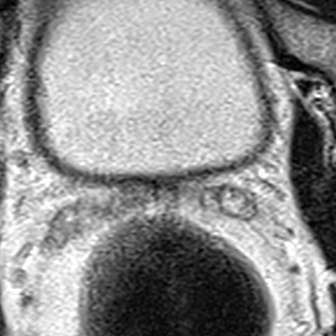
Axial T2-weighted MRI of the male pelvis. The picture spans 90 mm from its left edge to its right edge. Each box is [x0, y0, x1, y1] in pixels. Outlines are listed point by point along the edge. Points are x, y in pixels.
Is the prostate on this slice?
This slice does not pass through the prostate. The slice lies above the base of the gland.